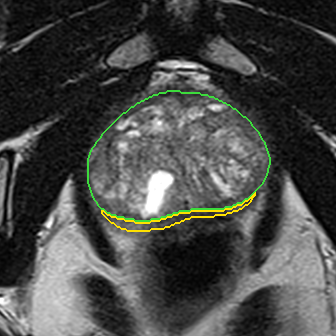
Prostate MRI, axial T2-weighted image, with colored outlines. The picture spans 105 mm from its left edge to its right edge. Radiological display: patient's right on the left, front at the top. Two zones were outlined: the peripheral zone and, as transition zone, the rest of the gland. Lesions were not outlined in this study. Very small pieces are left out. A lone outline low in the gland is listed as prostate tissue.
- The yellow line outlines the peripheral zone (PZ).
- Outlined in green: the transition zone.
This slice is at the apex. The gland measures 58 mm transverse by 44 mm anteroposterior on this slice.